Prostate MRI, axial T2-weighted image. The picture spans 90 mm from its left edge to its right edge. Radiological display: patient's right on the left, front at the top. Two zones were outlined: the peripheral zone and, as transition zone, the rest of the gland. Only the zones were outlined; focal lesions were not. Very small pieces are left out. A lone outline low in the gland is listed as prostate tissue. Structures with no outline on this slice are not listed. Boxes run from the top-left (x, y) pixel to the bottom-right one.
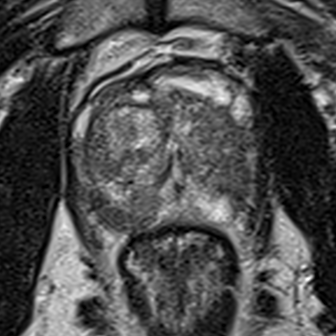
- Outlined prostate tissue: box (84, 91) to (254, 226).